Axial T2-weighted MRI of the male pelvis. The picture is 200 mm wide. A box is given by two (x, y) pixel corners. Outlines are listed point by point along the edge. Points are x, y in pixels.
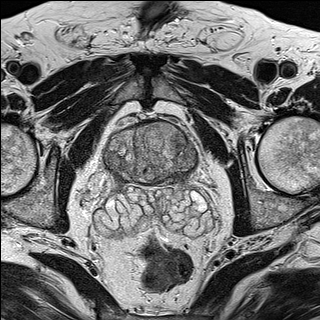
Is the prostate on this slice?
Yes.
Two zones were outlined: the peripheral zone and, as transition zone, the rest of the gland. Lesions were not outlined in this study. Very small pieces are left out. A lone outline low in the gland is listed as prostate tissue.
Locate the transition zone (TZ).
Box (105, 122)-(197, 185).